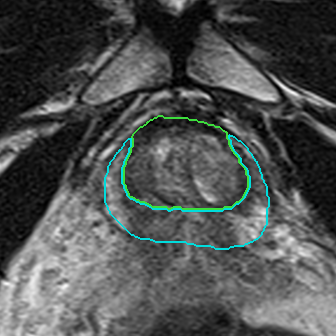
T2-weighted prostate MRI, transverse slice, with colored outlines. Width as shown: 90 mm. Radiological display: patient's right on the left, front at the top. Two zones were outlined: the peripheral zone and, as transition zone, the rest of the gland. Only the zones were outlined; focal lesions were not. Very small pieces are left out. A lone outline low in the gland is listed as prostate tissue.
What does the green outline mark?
The transition zone.
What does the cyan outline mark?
The peripheral zone.
Level: mid-gland. The gland measures 44 mm transverse by 36 mm anteroposterior on this slice. The transition zone makes up about 55% of the gland's cross-section.